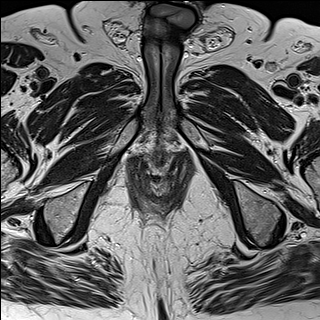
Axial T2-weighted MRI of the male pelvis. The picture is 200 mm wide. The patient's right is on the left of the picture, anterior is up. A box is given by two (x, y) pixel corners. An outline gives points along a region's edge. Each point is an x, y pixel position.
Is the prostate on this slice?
This slice does not pass through the prostate. The slice lies below the apex of the gland.